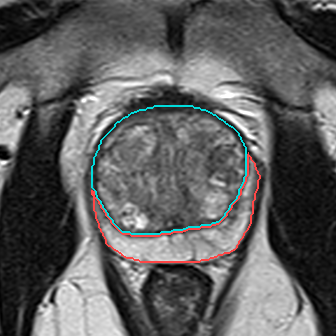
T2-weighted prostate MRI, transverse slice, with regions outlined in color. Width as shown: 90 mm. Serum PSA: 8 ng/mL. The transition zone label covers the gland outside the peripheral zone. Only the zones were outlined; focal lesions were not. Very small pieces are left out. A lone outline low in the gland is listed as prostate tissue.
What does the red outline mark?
The peripheral zone (PZ).
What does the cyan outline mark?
The transition zone.